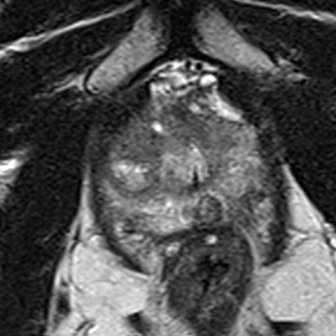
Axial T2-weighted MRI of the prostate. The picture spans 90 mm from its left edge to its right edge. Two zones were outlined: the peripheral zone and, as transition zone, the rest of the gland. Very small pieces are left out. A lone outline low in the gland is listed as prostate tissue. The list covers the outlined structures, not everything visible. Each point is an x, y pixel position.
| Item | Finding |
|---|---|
| Level | apex |
| Peripheral zone (PZ) | (235, 186) |
| Transition zone | (176, 147) |
| Gland size | 44 x 36 mm (transverse x anteroposterior) |